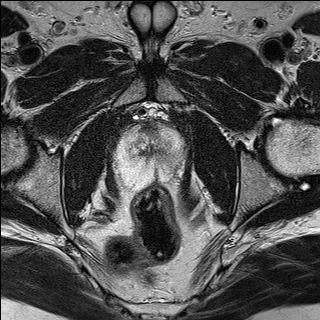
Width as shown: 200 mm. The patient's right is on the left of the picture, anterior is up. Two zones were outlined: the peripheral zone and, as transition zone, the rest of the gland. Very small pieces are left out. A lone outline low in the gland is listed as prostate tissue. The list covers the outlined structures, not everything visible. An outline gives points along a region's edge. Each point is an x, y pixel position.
Axial T2W image from a prostate MRI. Peripheral zone: outline 140,123 139,130 130,141 128,152 128,157 133,163 138,165 154,163 169,155 172,150 172,141 163,134 159,123 173,128 181,136 185,156 182,169 176,177 133,189 126,186 120,176 116,163 116,146 122,134. The transition zone is at outline 142,122 159,123 163,133 172,140 172,151 158,162 137,165 129,160 128,151 130,140. The peripheral zone has higher T2 signal than the transition zone.